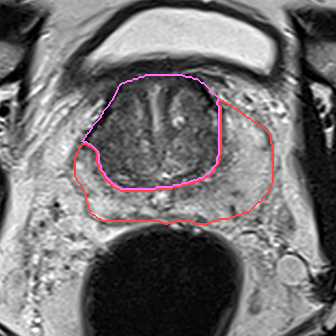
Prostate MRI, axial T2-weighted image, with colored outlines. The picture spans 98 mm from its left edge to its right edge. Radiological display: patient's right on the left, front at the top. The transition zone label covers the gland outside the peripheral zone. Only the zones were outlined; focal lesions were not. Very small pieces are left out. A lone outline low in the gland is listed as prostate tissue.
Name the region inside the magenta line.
The transition zone (TZ).
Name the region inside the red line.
The peripheral zone (PZ).
The transition zone makes up about 55% of the gland's cross-section. The peripheral zone has higher T2 signal than the transition zone.